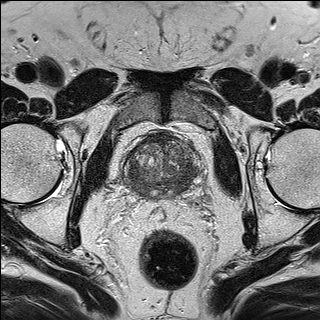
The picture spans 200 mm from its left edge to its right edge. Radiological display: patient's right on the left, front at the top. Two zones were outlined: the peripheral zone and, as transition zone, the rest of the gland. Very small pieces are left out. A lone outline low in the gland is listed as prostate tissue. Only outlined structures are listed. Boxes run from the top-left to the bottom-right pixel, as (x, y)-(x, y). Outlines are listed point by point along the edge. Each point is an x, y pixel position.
Axial T2-weighted MRI of the prostate. The peripheral zone (PZ) is at outline (131, 155) (131, 163) (136, 174) (143, 181) (149, 184) (168, 185) (179, 180) (189, 168) (192, 156) (196, 165) (194, 178) (187, 188) (176, 196) (166, 199) (151, 199) (144, 197) (135, 192) (128, 185) (124, 177) (123, 168). The transition zone (TZ) is at box (131, 138)-(192, 185). On this slice the prostate is 46 mm wide and 38 mm front to back. The transition zone makes up about 65% of the gland's cross-section.